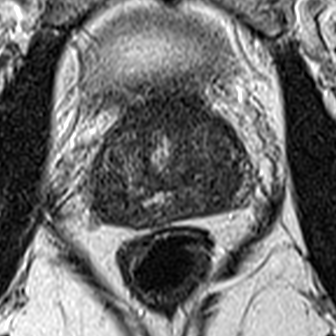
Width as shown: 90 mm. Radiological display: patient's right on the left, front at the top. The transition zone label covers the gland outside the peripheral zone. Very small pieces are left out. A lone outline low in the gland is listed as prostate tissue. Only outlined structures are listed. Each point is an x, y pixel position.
Findings: Prostate MRI, axial T2-weighted image. The slice passes through the prostate at the base. Position of the transition zone (TZ): (167, 160).